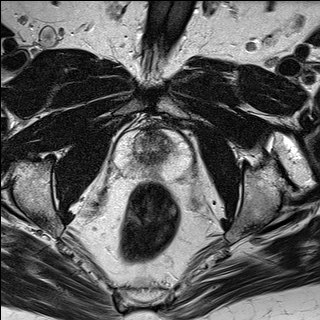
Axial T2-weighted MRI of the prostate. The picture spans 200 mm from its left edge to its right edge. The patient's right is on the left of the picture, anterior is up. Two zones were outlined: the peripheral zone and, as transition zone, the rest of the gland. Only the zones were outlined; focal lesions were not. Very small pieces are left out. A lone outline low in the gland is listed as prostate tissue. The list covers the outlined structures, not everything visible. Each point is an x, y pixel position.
Level: mid-gland. Position of the peripheral zone: (127, 162). Position of the transition zone (TZ): (152, 145). On this slice the prostate is 49 mm wide and 32 mm front to back. The transition zone makes up about 30% of the gland's cross-section. The peripheral zone has higher T2 signal than the transition zone.